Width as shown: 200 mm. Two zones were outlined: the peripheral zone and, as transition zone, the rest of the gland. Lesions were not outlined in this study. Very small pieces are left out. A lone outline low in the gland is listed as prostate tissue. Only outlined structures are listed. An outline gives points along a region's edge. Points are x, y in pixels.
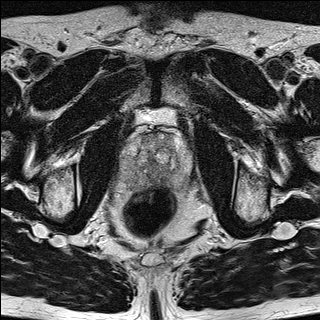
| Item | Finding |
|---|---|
| Study | Axial T2W image from a prostate MRI |
| Level | mid-gland |
| Peripheral zone (PZ) | outline 137,134 141,134 143,144 138,154 137,163 140,170 153,181 168,181 179,170 175,134 181,136 190,145 193,155 193,171 191,180 186,187 180,190 173,190 168,186 153,186 134,191 122,184 120,176 122,150 |
| Transition zone (TZ) | outline 149,131 175,133 179,171 169,181 152,181 138,167 143,144 139,133 |
| Gland size | 46 x 38 mm (transverse x anteroposterior) |